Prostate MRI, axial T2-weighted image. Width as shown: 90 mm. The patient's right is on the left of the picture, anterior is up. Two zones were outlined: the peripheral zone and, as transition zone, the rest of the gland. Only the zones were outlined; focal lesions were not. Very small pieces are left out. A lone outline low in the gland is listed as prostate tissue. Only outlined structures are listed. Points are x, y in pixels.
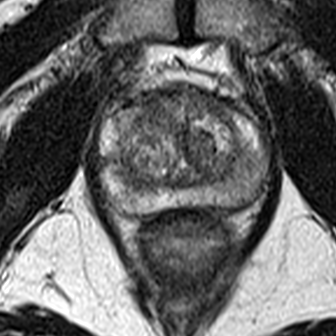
- Peripheral zone (PZ): (245, 171).
- The transition zone (TZ) is at (182, 139).
- The peripheral zone has higher T2 signal than the transition zone.